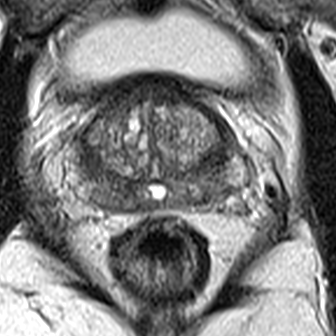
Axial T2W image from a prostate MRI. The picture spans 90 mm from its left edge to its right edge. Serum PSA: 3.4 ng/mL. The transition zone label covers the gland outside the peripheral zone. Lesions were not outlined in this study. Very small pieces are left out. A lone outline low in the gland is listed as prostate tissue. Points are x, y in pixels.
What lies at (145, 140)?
The transition zone.
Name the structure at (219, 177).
The peripheral zone.